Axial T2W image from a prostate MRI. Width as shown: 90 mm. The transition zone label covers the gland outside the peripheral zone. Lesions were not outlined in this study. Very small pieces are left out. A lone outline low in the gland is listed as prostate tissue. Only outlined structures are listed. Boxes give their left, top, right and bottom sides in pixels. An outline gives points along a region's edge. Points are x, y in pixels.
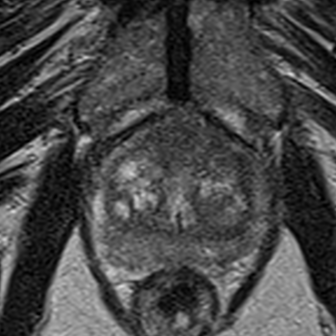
Peripheral zone (PZ): outline (146, 119) (152, 120) (111, 172) (106, 204) (111, 223) (122, 234) (135, 238) (187, 236) (199, 241) (219, 243) (237, 236) (251, 220) (253, 191) (246, 165) (233, 141) (253, 155) (265, 181) (265, 212) (258, 237) (248, 252) (228, 262) (189, 260) (174, 266) (151, 269) (128, 269) (102, 252) (87, 221) (90, 185) (99, 165) (118, 138) (131, 126). The transition zone (TZ) is at box left=106, top=115, right=253, bottom=243. About 65% of the gland's area here is transition zone.